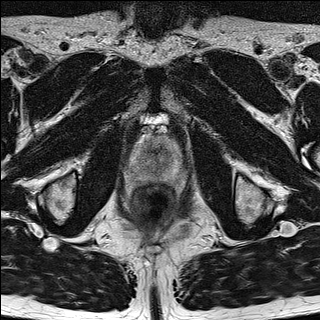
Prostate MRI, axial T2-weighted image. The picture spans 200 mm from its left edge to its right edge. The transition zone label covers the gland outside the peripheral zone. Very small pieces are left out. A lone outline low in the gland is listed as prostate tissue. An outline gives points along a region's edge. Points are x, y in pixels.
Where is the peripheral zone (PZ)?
Outline 145,133 172,136 180,143 186,159 182,184 134,185 125,180 126,158, leaving out outline 160,144 170,152 173,166 167,172 155,174 141,163 140,156 143,150.
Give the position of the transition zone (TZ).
Outline 160,144 170,152 173,166 167,172 155,174 141,163 140,156 143,150.